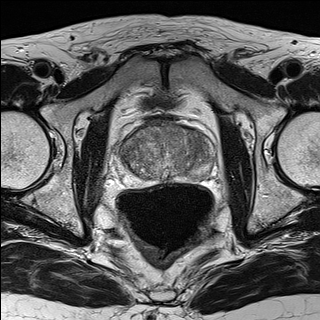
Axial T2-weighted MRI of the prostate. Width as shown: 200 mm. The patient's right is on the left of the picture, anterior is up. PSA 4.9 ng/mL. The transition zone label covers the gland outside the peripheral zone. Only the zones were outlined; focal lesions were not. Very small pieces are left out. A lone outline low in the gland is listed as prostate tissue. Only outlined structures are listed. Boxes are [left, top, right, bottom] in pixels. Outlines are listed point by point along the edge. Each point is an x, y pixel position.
Level: mid-gland. Peripheral zone (PZ): outline 194,130 198,130 205,134 212,141 214,146 214,163 210,172 203,180 199,182 162,183 150,187 126,186 121,182 121,180 117,175 113,162 115,154 115,147 121,140 125,142 121,151 122,159 135,174 144,179 149,179 153,177 165,178 182,173 193,168 201,162 205,157 207,153 206,145 199,136 191,131. Position of the transition zone (TZ): box [121, 122, 207, 179]. The gland measures 63 mm transverse by 41 mm anteroposterior on this slice. The peripheral zone is hyperintense to the transition zone.